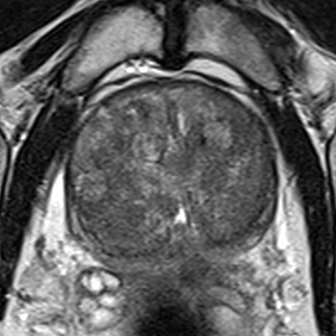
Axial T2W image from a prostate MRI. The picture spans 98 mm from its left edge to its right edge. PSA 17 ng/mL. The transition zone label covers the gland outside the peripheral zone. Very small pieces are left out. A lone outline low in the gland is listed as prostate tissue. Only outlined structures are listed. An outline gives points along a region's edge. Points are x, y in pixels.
- Level: mid-gland.
- Peripheral zone (PZ): outline (275, 191) (277, 201) (273, 218) (253, 247) (189, 269) (115, 269) (101, 262) (83, 244) (75, 220) (77, 216) (97, 238) (119, 251) (136, 254) (166, 251) (196, 243) (227, 241) (239, 236) (258, 217).
- Position of the transition zone (TZ): outline (150, 80) (214, 85) (265, 122) (280, 168) (276, 190) (240, 237) (135, 255) (110, 248) (74, 217) (65, 177) (82, 121) (106, 95).
- The gland measures 62 mm transverse by 55 mm anteroposterior on this slice.